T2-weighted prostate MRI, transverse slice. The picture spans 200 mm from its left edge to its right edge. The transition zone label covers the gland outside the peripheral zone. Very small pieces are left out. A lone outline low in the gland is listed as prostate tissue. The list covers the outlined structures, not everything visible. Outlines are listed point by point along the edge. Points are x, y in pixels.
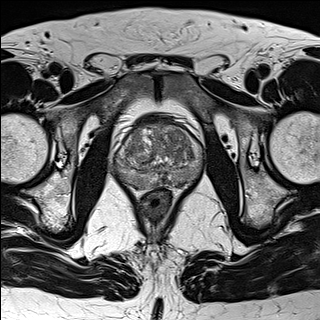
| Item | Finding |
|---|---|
| Level | mid-gland |
| Peripheral zone | outline 179,127 195,140 202,152 202,166 198,175 193,180 179,185 161,184 140,189 126,184 120,178 116,171 115,158 120,146 130,134 125,150 125,157 127,162 135,170 143,171 158,159 167,165 174,167 186,164 192,157 191,142 |
| Transition zone (TZ) | outline 148,123 179,127 191,141 191,160 173,168 159,160 144,171 134,170 126,161 125,149 130,133 |
| Transition zone share | about 55% of the gland's area |